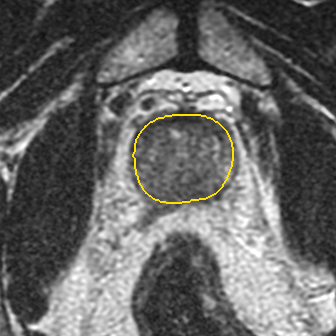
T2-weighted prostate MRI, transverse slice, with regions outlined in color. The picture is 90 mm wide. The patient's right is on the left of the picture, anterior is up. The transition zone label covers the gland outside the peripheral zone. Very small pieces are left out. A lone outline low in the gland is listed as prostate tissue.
- Yellow: the transition zone.